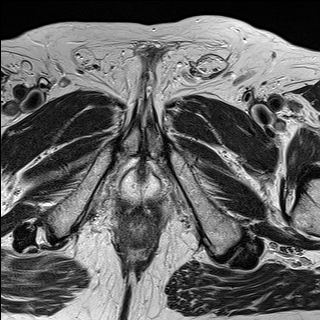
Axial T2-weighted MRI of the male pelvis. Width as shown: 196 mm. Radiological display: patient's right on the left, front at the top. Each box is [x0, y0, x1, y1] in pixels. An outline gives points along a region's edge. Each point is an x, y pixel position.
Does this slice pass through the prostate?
No. The slice lies below the apex of the gland.